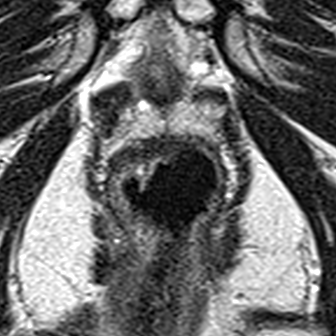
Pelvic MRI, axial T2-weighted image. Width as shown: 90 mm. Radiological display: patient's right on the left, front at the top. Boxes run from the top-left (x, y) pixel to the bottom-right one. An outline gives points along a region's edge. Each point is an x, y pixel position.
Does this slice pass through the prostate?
No. The slice lies below the apex of the gland.